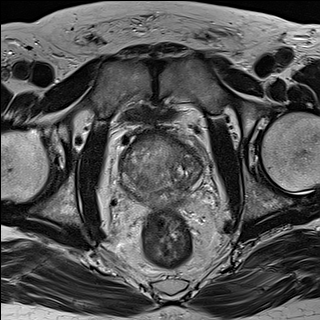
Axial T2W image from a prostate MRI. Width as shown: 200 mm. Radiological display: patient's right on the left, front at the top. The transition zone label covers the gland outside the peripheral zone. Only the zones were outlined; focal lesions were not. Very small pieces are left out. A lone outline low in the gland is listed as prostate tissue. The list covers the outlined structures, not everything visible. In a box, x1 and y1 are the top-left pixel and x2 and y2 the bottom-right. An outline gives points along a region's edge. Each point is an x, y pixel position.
Findings: This slice is at the mid-gland. The peripheral zone (PZ) is at outline 197,157 201,163 201,175 198,181 186,191 181,198 158,209 140,202 135,196 132,195 126,189 121,177 122,171 133,178 135,182 146,191 152,193 165,193 179,186 191,174 195,168. Position of the transition zone: box x1=121 y1=137 x2=197 y2=193.